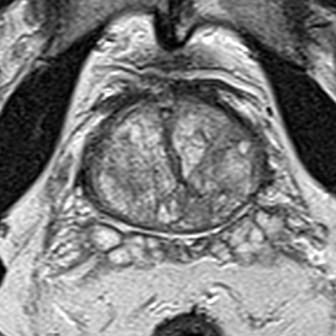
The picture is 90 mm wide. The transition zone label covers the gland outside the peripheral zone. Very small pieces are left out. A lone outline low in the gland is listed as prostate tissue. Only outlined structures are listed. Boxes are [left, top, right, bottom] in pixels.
Axial T2W image from a prostate MRI. Position of the transition zone: box [85, 93, 262, 231].